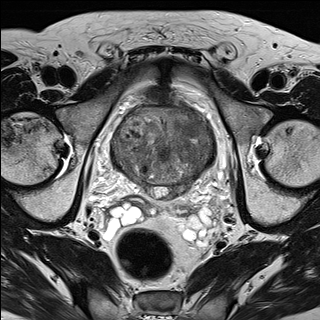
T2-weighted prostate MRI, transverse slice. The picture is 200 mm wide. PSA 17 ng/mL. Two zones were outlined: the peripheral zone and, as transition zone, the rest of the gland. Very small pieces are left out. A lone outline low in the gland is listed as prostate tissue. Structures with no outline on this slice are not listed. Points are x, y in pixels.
The transition zone (TZ) is at (157, 145).